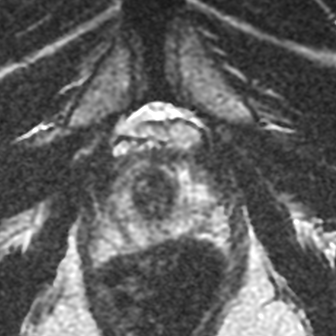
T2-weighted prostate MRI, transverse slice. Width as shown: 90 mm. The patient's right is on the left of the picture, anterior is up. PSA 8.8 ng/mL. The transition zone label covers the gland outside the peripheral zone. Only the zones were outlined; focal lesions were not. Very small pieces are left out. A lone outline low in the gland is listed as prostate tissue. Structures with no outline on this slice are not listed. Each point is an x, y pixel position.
Peripheral zone: (194, 203). The transition zone is at (154, 193). The gland measures 32 mm transverse by 27 mm anteroposterior on this slice. The peripheral zone is hyperintense to the transition zone.